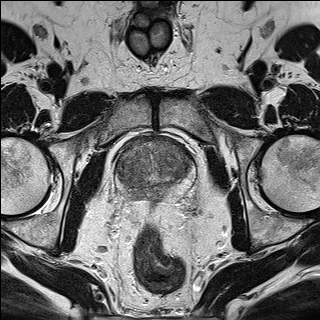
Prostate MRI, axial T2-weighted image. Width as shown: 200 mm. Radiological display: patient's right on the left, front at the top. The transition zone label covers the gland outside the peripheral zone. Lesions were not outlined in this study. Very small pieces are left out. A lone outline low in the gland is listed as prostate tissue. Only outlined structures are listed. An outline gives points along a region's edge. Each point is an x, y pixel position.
- The slice passes through the prostate at the mid-gland.
- Peripheral zone: outline (192, 162) (196, 170) (195, 180) (187, 192) (178, 200) (175, 201) (165, 201) (158, 199) (144, 200) (130, 199) (126, 197) (119, 190) (117, 185) (116, 174) (118, 177) (124, 183) (142, 189) (160, 190) (168, 188) (175, 182) (181, 180) (189, 172).
- Position of the transition zone (TZ): outline (149, 139) (177, 145) (193, 160) (189, 173) (169, 188) (141, 190) (123, 183) (115, 174) (123, 154) (135, 144).
- The transition zone makes up about 75% of the gland's cross-section.
- The peripheral zone is hyperintense to the transition zone.